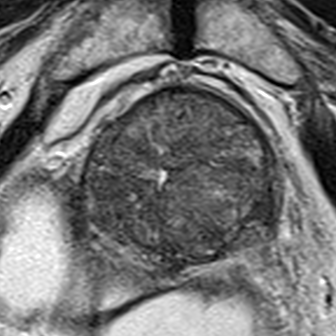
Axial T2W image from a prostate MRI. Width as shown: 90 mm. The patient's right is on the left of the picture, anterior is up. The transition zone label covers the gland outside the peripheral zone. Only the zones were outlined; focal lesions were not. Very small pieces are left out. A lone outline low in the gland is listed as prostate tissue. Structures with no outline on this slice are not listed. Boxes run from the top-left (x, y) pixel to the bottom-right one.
{"transition zone (TZ)": "box (93, 94) to (268, 262)"}